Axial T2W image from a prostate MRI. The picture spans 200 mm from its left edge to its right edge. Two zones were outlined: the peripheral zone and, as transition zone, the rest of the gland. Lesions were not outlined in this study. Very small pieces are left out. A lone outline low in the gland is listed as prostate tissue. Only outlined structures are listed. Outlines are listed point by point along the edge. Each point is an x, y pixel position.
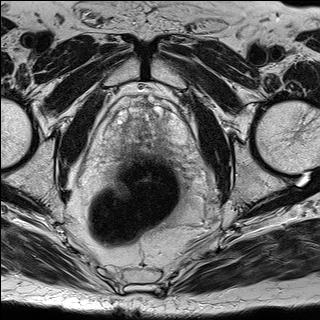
{"level": "mid-gland", "peripheral zone (PZ)": "outline 139,106 157,106 177,115 186,125 187,143 159,156 123,154 110,149 103,140 108,123 119,111, with a gap at outline 139,116 159,118 167,132 154,143 131,141 125,135 125,127 129,120", "transition zone (TZ)": "outline 139,116 159,118 167,132 154,143 131,141 125,135 125,127 129,120", "gland size": "53 x 31 mm (transverse x anteroposterior)"}